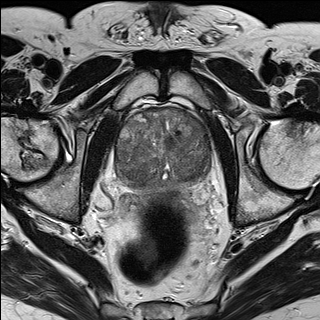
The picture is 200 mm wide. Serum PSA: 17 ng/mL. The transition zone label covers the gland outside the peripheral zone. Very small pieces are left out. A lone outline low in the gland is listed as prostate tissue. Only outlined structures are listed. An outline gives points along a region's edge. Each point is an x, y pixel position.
Findings: Axial T2W image from a prostate MRI. Peripheral zone: outline 211,157 208,174 203,180 190,187 185,187 177,190 172,190 170,188 160,191 137,190 126,185 118,176 118,172 120,170 132,180 141,184 155,184 172,180 186,179 195,176 202,169. The transition zone is at outline 151,106 181,108 205,126 213,158 196,177 140,185 118,172 114,150 124,122 134,113. The gland measures 61 mm transverse by 53 mm anteroposterior on this slice. About 90% of the gland's area here is transition zone.